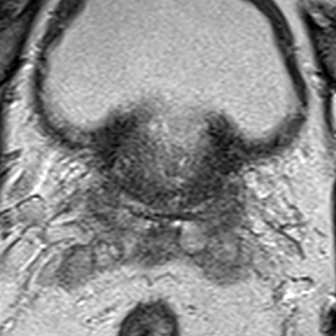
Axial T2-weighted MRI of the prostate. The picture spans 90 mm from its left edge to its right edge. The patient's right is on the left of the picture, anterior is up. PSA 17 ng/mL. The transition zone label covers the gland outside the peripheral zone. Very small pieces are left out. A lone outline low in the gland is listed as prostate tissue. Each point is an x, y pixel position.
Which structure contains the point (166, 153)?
The transition zone (TZ).
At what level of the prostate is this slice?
Base.